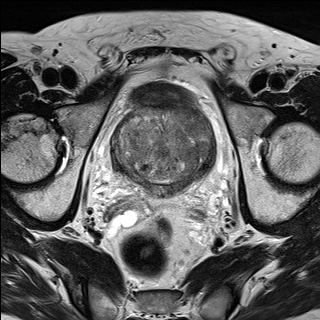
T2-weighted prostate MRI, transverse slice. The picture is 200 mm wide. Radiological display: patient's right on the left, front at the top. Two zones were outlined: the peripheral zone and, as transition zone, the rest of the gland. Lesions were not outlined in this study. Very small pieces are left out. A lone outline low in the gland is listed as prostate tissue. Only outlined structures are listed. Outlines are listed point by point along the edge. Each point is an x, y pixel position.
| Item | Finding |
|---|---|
| Transition zone (TZ) | outline 168,103 191,106 209,121 217,138 215,157 201,170 171,184 137,183 116,160 112,148 115,130 132,111 |